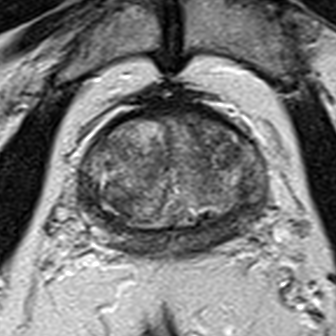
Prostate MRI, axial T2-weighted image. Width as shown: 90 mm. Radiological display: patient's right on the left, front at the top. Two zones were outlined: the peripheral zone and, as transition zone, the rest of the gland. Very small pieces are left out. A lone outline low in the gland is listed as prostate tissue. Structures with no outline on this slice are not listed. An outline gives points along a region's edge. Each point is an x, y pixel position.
{"level": "mid-gland", "peripheral zone (PZ)": "outline 246,138 258,149 264,164 266,209 244,229 214,245 183,255 148,257 110,245 93,233 82,217 79,179 85,171 95,182 107,213 120,224 149,229 202,226 240,202 247,171", "transition zone (TZ)": "outline 150,110 202,110 244,135 245,191 233,210 193,229 129,227 107,214 84,170 89,147 120,119", "gland size": "50 x 39 mm (transverse x anteroposterior)", "transition zone share": "about 70% of the gland's area"}